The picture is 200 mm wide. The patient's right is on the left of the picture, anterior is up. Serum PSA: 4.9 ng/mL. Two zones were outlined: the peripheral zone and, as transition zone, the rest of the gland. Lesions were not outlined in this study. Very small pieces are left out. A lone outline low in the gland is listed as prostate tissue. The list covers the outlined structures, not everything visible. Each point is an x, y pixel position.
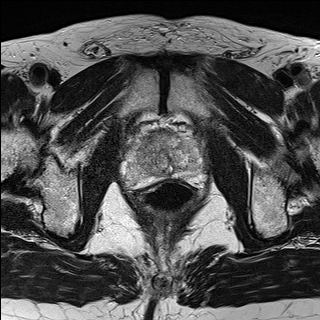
Axial T2-weighted MRI of the prostate. This slice is at the apex. Peripheral zone (PZ): (180, 170). Position of the transition zone: (163, 151).